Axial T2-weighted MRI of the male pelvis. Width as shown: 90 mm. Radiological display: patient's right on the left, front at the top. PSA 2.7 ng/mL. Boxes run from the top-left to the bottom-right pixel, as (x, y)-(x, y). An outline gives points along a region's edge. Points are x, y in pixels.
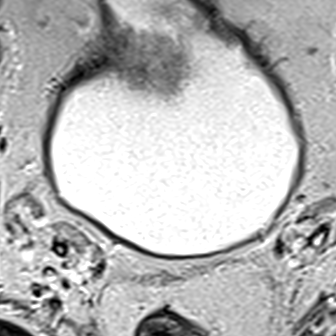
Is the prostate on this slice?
The prostate is not on this slice. The slice lies above the base of the gland.